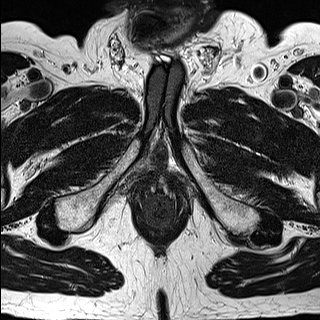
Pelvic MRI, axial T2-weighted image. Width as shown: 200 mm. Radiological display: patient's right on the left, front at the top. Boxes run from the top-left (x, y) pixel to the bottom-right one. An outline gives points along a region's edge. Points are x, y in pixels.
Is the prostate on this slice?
This slice does not pass through the prostate. The slice is inferior to the prostate apex.